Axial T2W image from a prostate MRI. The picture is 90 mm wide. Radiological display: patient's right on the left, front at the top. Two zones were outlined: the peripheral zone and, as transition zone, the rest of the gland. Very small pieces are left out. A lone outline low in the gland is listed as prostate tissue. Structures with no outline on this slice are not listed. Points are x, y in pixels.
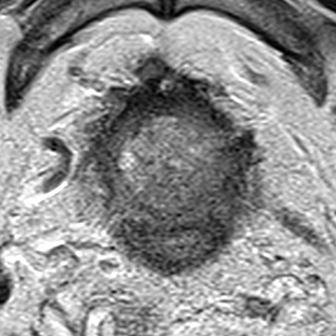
{"transition zone (TZ)": "(164, 164)"}